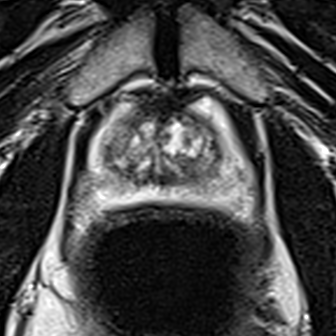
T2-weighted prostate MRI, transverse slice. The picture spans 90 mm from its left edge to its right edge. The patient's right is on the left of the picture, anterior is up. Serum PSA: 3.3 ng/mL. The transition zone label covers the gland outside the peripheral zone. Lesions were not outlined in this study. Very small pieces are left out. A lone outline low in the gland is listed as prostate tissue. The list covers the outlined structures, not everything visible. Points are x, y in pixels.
- This slice is at the mid-gland.
- Peripheral zone: (229, 180).
- Position of the transition zone: (173, 147).
- The gland measures 43 mm transverse by 28 mm anteroposterior on this slice.
- About 50% of the gland's area here is transition zone.
- The peripheral zone has higher T2 signal than the transition zone.